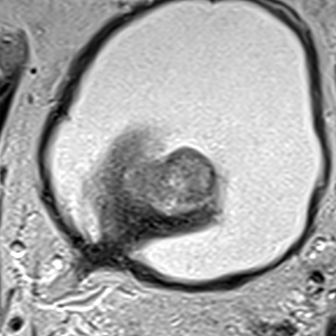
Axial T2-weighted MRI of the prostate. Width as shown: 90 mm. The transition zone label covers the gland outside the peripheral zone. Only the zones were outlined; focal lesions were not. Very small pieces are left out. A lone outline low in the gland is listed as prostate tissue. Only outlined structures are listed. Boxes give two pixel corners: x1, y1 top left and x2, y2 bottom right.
The slice passes through the prostate at the base. Transition zone (TZ): box x1=126 y1=148 x2=215 y2=216.